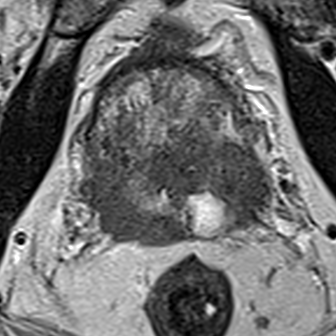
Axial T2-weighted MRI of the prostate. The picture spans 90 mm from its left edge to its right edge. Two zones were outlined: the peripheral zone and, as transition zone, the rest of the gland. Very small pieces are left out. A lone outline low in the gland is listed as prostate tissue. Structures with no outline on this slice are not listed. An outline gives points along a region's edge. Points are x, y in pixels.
{"peripheral zone": "outline (250, 156) (261, 169) (258, 200) (231, 229) (154, 245) (112, 231) (97, 209) (96, 161) (144, 170)", "transition zone": "outline (165, 57) (201, 62) (231, 83) (259, 157) (204, 169) (91, 163) (101, 87) (131, 62)"}